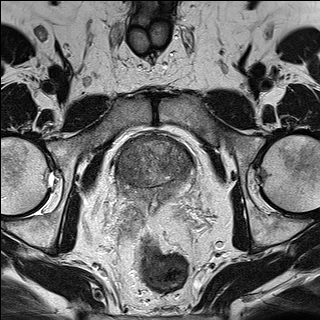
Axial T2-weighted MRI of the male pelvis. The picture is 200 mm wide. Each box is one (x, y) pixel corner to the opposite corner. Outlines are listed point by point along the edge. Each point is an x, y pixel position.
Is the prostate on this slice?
Yes.
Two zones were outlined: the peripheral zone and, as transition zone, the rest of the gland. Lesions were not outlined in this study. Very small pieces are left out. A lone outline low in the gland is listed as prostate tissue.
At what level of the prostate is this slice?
Mid-gland.
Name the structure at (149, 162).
The transition zone (TZ).
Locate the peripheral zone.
Outline 192,162 195,172 194,180 185,192 177,196 164,198 130,197 123,193 118,185 116,175 117,164 124,177 130,183 139,187 152,187 180,178 186,172.